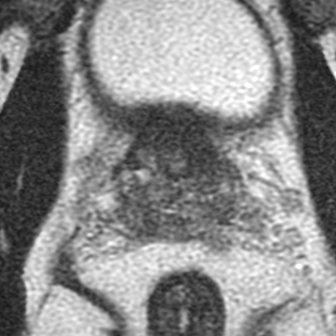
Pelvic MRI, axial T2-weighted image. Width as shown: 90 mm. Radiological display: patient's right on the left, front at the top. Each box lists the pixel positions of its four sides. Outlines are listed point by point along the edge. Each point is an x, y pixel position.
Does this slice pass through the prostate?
Yes.
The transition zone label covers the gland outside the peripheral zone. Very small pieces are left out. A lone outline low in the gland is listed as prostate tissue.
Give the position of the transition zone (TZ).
Box left=114, top=111, right=238, bottom=243.
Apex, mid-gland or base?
Base.